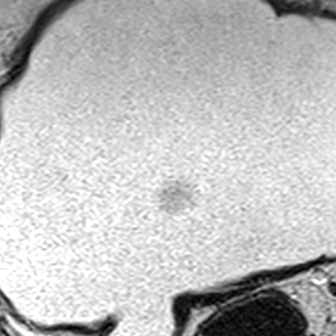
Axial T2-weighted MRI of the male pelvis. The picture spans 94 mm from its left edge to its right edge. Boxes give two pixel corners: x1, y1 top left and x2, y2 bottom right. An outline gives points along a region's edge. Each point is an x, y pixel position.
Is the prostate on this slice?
No. The slice is superior to the prostate base.